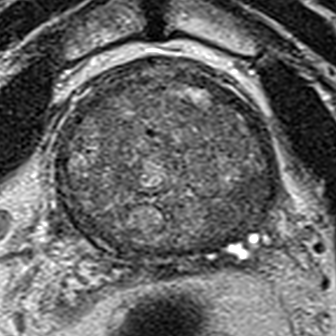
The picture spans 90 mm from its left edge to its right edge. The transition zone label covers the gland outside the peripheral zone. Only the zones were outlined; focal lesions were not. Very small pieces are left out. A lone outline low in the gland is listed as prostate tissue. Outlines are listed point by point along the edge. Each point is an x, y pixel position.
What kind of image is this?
Axial T2W image from a prostate MRI.
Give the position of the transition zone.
Outline 147,78 212,90 260,143 267,193 255,220 221,246 115,253 81,234 65,210 57,171 74,123 100,95.